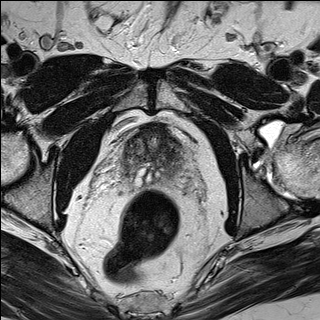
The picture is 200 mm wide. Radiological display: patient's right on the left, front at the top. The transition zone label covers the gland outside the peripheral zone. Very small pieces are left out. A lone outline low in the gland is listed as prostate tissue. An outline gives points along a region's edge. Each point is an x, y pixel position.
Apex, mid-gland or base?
Base.
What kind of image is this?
Prostate MRI, axial T2-weighted image.
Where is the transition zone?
Outline 151,124 168,129 176,139 181,147 176,162 142,164 127,158 127,141.